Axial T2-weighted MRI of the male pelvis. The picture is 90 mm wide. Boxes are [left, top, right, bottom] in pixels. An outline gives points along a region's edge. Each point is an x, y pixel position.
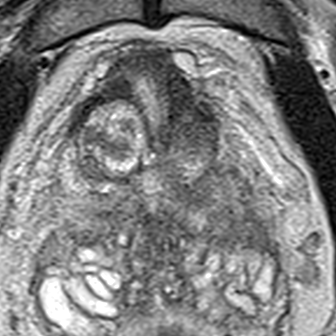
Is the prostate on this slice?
Yes.
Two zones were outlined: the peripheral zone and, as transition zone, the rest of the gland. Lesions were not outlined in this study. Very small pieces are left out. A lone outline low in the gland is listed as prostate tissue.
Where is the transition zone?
Outline 112,98 135,103 156,132 188,110 207,117 214,130 207,164 149,196 85,193 70,173 72,142 87,114.
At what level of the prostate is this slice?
Base.